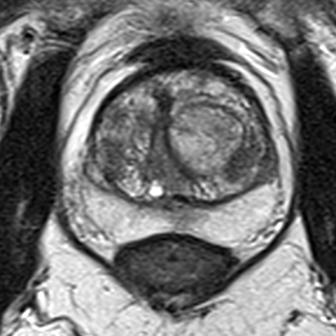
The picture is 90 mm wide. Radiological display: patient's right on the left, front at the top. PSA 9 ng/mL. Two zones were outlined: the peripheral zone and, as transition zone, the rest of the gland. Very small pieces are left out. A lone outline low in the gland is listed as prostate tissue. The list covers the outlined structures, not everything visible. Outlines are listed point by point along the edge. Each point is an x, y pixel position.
T2-weighted prostate MRI, transverse slice. Level: mid-gland. Peripheral zone: outline (93, 150) (96, 164) (113, 184) (148, 201) (215, 203) (230, 198) (263, 174) (269, 154) (280, 166) (282, 191) (259, 233) (237, 245) (218, 245) (193, 233) (155, 233) (142, 240) (124, 240) (100, 228) (89, 212) (82, 166). The transition zone (TZ) is at outline (181, 61) (237, 78) (270, 126) (265, 176) (216, 205) (131, 198) (99, 174) (89, 149) (96, 112) (116, 87). The gland measures 54 mm transverse by 49 mm anteroposterior on this slice. About 70% of the gland's area here is transition zone. The peripheral zone has higher T2 signal than the transition zone.